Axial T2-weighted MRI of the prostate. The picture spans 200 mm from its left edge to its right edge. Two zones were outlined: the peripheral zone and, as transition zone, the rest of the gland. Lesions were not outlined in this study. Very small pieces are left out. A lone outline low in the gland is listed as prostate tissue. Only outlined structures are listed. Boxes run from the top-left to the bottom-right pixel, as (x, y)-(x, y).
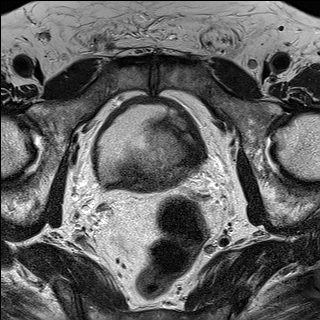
{"level": "base", "transition zone": "box (138, 129)-(180, 167)"}